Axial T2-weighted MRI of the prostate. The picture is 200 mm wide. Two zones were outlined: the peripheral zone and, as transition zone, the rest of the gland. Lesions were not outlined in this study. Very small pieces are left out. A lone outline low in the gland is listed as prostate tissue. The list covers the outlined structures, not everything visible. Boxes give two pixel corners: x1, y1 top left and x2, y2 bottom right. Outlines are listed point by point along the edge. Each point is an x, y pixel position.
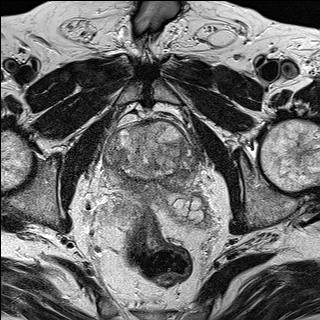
Findings: Peripheral zone: outline 186,139 196,152 196,165 192,172 180,181 157,185 130,186 113,182 108,178 104,171 104,157 118,171 128,177 149,181 167,178 179,167 181,163. Position of the transition zone (TZ): box x1=104 y1=122 x2=187 y2=181. The gland measures 59 mm transverse by 40 mm anteroposterior on this slice. About 80% of the gland's area here is transition zone.